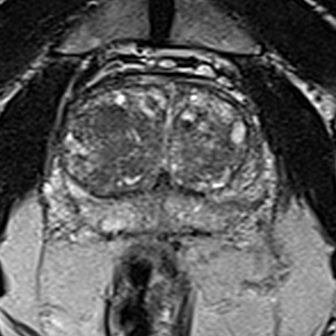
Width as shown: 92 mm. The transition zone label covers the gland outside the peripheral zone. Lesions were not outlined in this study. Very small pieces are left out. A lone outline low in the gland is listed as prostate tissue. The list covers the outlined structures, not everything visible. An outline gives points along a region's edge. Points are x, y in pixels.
- T2-weighted prostate MRI, transverse slice.
- Peripheral zone (PZ): outline (255, 139) (261, 144) (263, 202) (245, 218) (217, 232) (171, 235) (104, 230) (81, 210) (67, 180) (68, 174) (107, 198) (131, 196) (168, 184) (209, 196) (238, 178).
- Position of the transition zone (TZ): outline (142, 71) (205, 78) (243, 110) (257, 137) (234, 185) (210, 197) (168, 185) (106, 199) (64, 171) (61, 135) (73, 99).
- On this slice the prostate is 55 mm wide and 44 mm front to back.